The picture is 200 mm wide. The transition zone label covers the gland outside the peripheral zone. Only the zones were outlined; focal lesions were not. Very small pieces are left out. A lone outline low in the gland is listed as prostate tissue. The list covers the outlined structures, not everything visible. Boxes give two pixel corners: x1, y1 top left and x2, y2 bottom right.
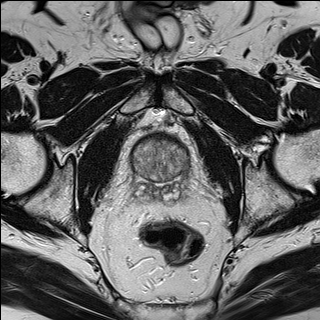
Findings: Axial T2W image from a prostate MRI. The transition zone (TZ) is at box x1=132 y1=133 x2=189 y2=182.